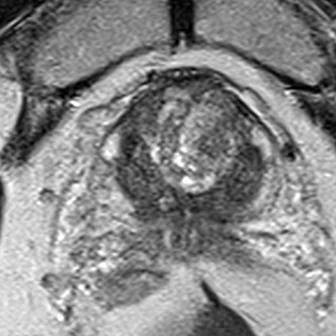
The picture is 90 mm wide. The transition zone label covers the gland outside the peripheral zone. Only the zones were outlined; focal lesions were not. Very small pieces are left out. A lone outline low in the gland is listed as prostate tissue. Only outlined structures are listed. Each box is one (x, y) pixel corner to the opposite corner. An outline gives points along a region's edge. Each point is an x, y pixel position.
{"study": "Prostate MRI, axial T2-weighted image", "level": "mid-gland", "peripheral zone": "outline 235,102 277,144 277,191 260,211 239,218 190,214 166,223 140,225 123,220 102,199 97,182 100,158 118,123 133,109 139,144 162,179 192,192 210,190 222,183 249,146 249,124", "transition zone (TZ)": "box (134, 80) to (249, 192)", "gland size": "49 x 39 mm (transverse x anteroposterior)"}